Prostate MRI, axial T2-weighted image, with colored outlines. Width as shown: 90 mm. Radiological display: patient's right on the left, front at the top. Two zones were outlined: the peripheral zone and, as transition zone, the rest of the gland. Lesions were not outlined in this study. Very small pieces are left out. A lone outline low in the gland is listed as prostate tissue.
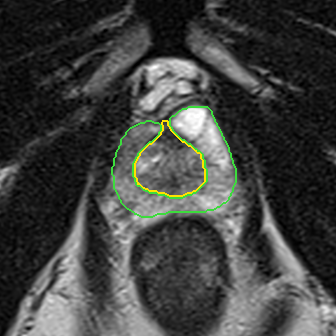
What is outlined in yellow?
The transition zone.
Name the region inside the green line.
The peripheral zone.